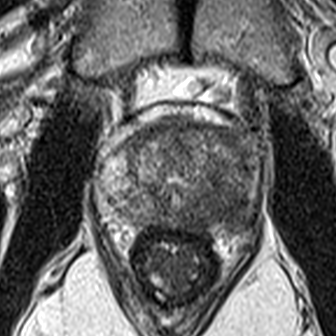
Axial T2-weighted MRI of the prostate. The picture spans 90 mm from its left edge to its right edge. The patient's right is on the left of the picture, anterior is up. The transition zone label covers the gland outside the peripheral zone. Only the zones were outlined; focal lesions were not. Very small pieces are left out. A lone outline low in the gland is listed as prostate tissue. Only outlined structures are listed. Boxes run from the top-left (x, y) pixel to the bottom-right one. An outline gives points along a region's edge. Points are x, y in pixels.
Peripheral zone (PZ): outline 204,127 231,136 243,153 243,198 229,215 198,230 174,230 126,222 103,203 98,166 130,137 129,170 147,197 159,202 190,202 204,195 215,179 215,161. Transition zone (TZ): box (129, 118) to (215, 202). The transition zone makes up about 45% of the gland's cross-section.